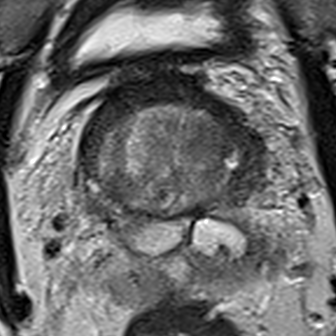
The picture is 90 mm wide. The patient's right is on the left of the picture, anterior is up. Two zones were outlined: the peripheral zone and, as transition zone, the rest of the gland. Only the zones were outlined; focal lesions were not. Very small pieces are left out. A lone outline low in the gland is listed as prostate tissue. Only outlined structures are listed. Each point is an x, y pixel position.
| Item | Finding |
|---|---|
| Study | Axial T2W image from a prostate MRI |
| Level | mid-gland |
| Peripheral zone | right (108, 208); left (228, 193) |
| Transition zone | (167, 150) |